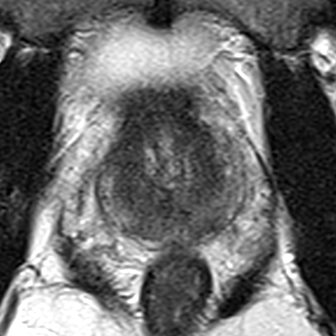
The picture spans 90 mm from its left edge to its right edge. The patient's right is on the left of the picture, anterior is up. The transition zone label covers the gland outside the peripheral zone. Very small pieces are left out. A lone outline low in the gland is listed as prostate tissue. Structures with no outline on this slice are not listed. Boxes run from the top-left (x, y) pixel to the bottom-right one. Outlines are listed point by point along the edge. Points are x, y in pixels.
Findings: Axial T2W image from a prostate MRI. The peripheral zone is at outline 205,121 232,135 246,163 246,195 232,228 216,240 180,249 154,249 119,237 95,192 95,170 104,147 122,128 113,155 116,189 150,218 177,221 203,209 216,191 218,168. The transition zone (TZ) is at box (113, 111) to (218, 221). On this slice the prostate is 41 mm wide and 37 mm front to back. The peripheral zone has higher T2 signal than the transition zone.